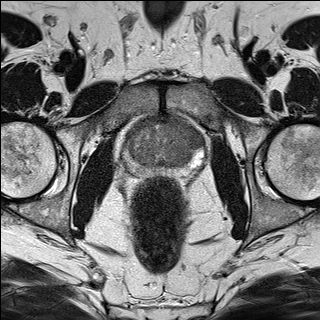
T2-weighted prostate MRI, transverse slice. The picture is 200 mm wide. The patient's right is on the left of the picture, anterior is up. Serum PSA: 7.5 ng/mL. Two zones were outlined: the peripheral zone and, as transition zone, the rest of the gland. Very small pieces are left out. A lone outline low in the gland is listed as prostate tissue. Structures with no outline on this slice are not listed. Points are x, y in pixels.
The slice passes through the prostate at the mid-gland. Peripheral zone: (137, 169). Transition zone: (159, 140). The gland measures 49 mm transverse by 39 mm anteroposterior on this slice. The peripheral zone is hyperintense to the transition zone.